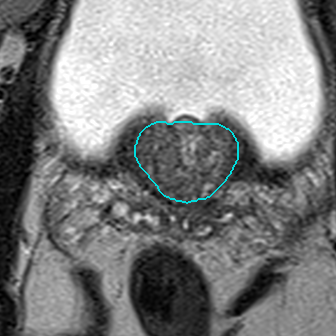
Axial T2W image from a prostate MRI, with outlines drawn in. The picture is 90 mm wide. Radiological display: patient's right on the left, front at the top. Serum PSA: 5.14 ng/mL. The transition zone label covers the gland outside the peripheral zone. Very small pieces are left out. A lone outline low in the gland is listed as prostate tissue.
{"cyan": "transition zone"}